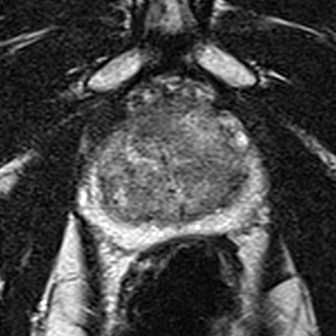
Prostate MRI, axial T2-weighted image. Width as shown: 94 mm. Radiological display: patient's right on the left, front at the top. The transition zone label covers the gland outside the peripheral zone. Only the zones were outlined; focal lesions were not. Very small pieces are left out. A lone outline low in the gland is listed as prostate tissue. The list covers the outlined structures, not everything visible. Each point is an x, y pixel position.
Level: apex. The peripheral zone is at (87, 197). Position of the transition zone (TZ): (173, 162). On this slice the prostate is 53 mm wide and 42 mm front to back. The transition zone makes up about 70% of the gland's cross-section. The peripheral zone has higher T2 signal than the transition zone.